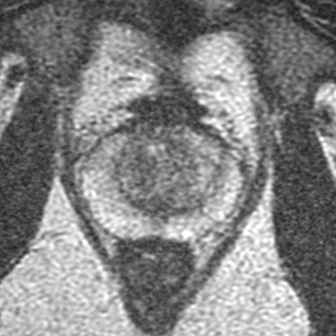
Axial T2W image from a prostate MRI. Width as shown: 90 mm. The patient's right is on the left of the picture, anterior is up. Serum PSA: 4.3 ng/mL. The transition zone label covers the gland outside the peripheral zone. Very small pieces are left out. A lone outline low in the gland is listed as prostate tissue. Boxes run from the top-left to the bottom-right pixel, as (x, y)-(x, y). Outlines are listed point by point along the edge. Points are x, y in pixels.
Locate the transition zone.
Box (115, 125)-(228, 217).
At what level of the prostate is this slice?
Mid-gland.
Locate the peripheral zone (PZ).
Outline (115, 134) (125, 137) (116, 164) (116, 180) (128, 198) (147, 211) (178, 217) (200, 205) (214, 188) (217, 161) (226, 142) (245, 164) (239, 200) (221, 221) (187, 243) (160, 237) (124, 240) (106, 231) (87, 206) (77, 177) (90, 148).